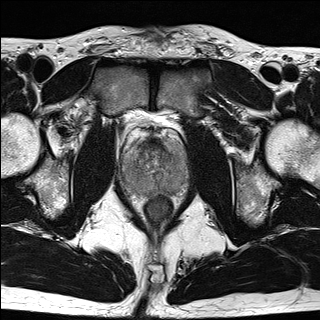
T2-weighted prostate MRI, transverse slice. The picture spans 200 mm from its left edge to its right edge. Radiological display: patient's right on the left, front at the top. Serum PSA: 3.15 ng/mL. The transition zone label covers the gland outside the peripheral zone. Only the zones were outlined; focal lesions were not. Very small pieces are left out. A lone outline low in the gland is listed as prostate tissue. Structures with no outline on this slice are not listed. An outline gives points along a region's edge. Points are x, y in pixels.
{"level": "mid-gland", "peripheral zone (PZ)": "outline 163,136 176,138 185,147 187,189 181,196 157,195 148,199 137,199 127,191 121,180 123,155 133,144 142,140 137,161 139,169 149,174 167,172 172,167 172,158 162,143", "transition zone": "outline 153,137 162,137 163,144 171,154 172,168 168,172 148,174 138,168 137,160 142,140", "transition zone share": "about 30% of the gland's area"}